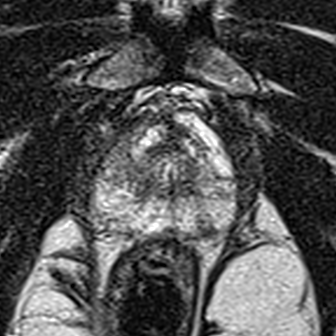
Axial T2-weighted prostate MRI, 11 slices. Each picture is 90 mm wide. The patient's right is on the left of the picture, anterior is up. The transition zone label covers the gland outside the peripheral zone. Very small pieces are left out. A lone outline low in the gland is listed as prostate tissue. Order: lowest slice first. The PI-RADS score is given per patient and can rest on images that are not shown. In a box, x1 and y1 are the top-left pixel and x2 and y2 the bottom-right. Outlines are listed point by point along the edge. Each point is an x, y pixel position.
Picture 1, apex. Peripheral zone: outline 180,110 199,114 225,146 238,197 229,221 217,230 177,237 132,235 94,223 96,172 102,165 142,195 171,198 194,182 199,148 176,122 172,112.
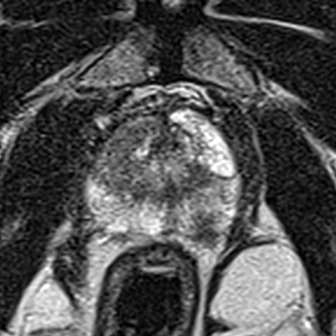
Picture 2, apex. The peripheral zone is at outline 172,111 196,111 224,139 236,163 239,193 227,227 212,237 176,230 109,237 87,199 92,171 110,186 140,198 174,198 194,184 199,160 171,127.
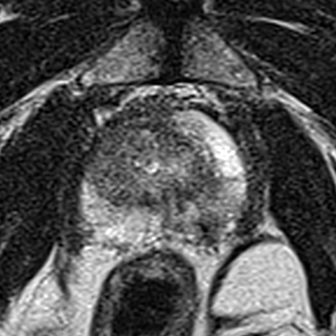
Picture 3, apex. The peripheral zone is at outline 174,107 212,116 234,138 252,179 243,227 229,237 207,240 163,235 131,244 104,242 90,230 80,208 86,172 105,197 119,202 183,200 208,177 211,158 174,130.
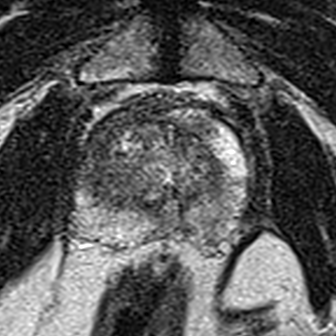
Picture 4, mid-gland. Position of the peripheral zone: outline 163,104 193,104 234,121 248,152 246,214 210,246 172,235 156,235 123,249 101,246 82,232 73,215 73,194 88,147 99,171 101,193 129,207 188,205 202,200 215,180 213,157 197,139 162,118.
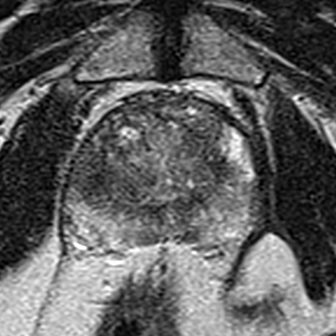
Picture 5, mid-gland. Peripheral zone: outline 191,102 222,109 252,139 264,186 255,227 236,244 165,240 121,249 90,244 71,232 60,195 82,146 96,196 129,214 179,209 215,185 220,160 206,132 190,118.
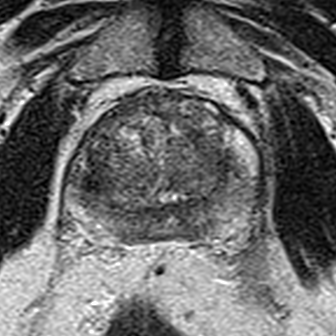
Picture 6, mid-gland. The peripheral zone is at outline 225,117 245,132 262,159 260,205 248,253 226,254 186,240 102,247 71,230 61,194 71,156 89,134 85,180 94,198 115,212 160,212 199,200 220,182.
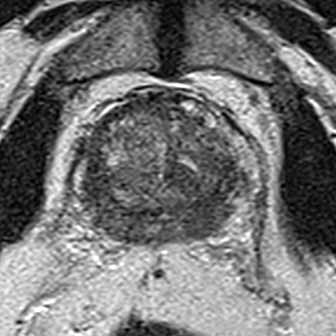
Picture 7, mid-gland. The peripheral zone is at outline 202,119 222,128 239,155 241,197 226,223 204,239 146,244 113,239 89,219 73,190 73,173 87,140 99,155 108,196 129,214 167,214 195,207 209,198 224,180 227,164.
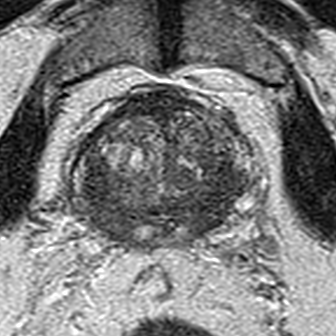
Picture 8, mid-gland. The peripheral zone is at outline 88,145 89,162 101,189 116,204 138,214 176,214 202,202 225,174 232,148 241,168 236,197 220,220 194,239 168,247 121,242 99,230 83,214 73,194 71,175.
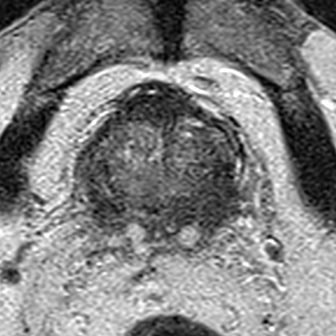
Picture 9, base. Transition zone: box x1=85 y1=104 x2=239 y2=226.
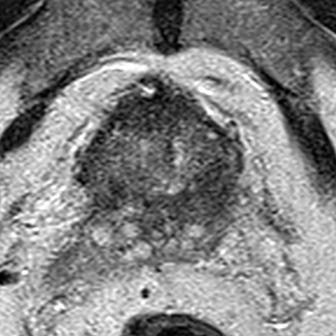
Picture 10, base. The transition zone is at box x1=87 y1=102 x2=236 y2=211.
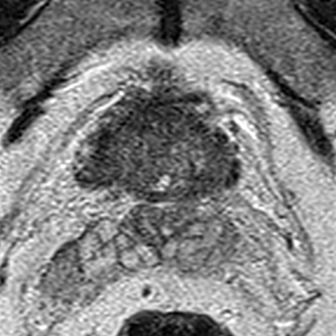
Picture 11, base. The transition zone is at box x1=75 y1=97 x2=239 y2=198.
Summary: Largest cross-section: about 54 x 44 mm (transverse x anteroposterior). About 60% of the outlined gland is transition zone. About 40% of the outlined gland is peripheral zone. PI-RADS 4: clinically significant cancer likely.